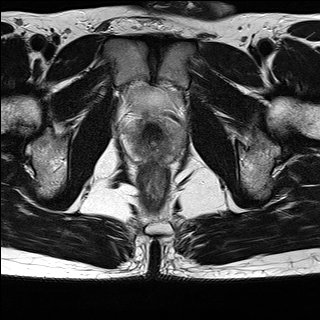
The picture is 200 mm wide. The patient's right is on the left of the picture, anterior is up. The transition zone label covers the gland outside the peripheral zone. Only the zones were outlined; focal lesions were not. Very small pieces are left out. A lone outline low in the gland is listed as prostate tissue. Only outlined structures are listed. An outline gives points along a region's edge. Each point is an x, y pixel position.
{"study": "Axial T2-weighted MRI of the prostate", "peripheral zone (PZ)": "outline (144, 118) (174, 124) (183, 132) (180, 149) (173, 159) (141, 161) (126, 148) (125, 130), with a gap at outline (151, 121) (160, 126) (164, 135) (162, 144) (154, 148) (144, 146) (140, 138) (142, 125)", "transition zone (TZ)": "outline (151, 121) (160, 126) (164, 135) (162, 144) (154, 148) (144, 146) (140, 138) (142, 125)", "gland size": "37 x 26 mm (transverse x anteroposterior)", "peripheral zone signal": "hyperintense to the transition zone"}